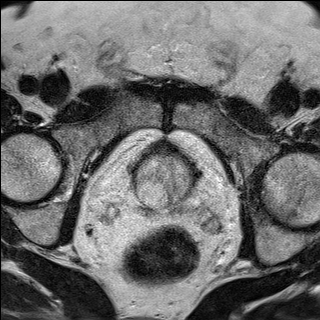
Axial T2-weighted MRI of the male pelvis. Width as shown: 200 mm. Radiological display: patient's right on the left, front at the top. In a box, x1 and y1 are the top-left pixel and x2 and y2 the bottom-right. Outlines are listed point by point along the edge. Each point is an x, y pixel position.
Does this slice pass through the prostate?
Yes.
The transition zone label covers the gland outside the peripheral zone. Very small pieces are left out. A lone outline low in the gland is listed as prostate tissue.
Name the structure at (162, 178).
The transition zone (TZ).